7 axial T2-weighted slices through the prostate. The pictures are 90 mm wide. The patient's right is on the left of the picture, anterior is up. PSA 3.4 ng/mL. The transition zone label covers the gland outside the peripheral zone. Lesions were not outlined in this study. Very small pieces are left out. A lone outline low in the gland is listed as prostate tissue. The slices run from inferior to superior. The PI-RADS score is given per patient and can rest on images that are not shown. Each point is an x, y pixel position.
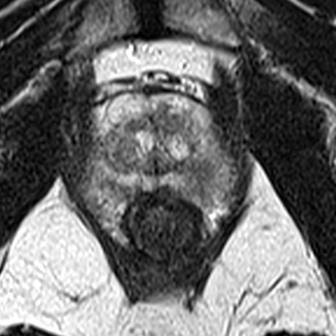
Picture 1, apex. The outlined prostate tissue is at (155, 139).
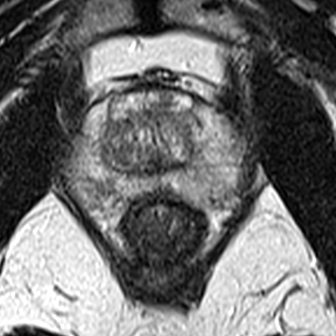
Picture 2, mid-gland. Peripheral zone (PZ): (216, 165).
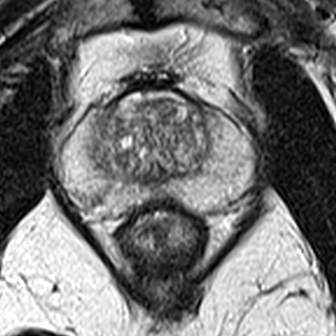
Picture 3, mid-gland. The peripheral zone (PZ) is at (229, 164).
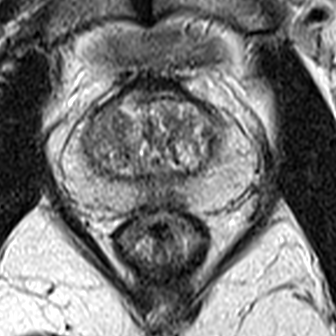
Picture 4, mid-gland. Peripheral zone (PZ): (234, 162).
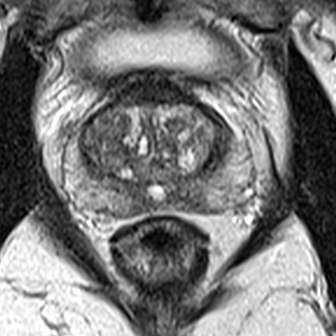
Picture 5, mid-gland. The peripheral zone (PZ) is at (224, 184).
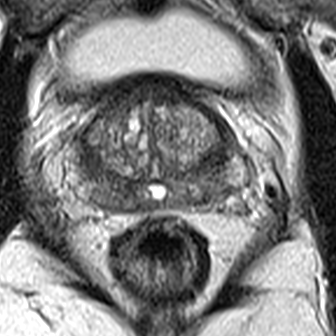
Picture 6, base. Position of the peripheral zone (PZ): (219, 177).
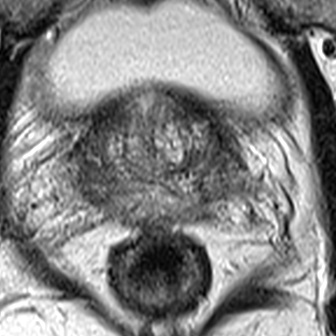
Picture 7, base. The peripheral zone (PZ) is at (171, 197).
Summary: At its widest the gland measures about 51 mm transverse by 34 mm anteroposterior. About 45% of the outlined gland is transition zone. Assessment category: PI-RADS 4 (clinically significant cancer likely).